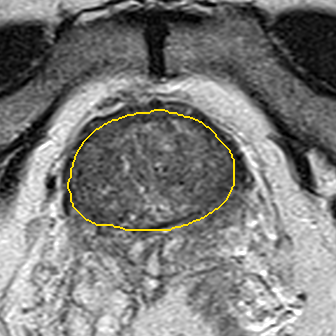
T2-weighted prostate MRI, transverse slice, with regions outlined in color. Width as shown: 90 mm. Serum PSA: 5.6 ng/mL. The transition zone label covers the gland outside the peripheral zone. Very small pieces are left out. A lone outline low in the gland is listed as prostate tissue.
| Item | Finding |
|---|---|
| Yellow | transition zone (TZ) |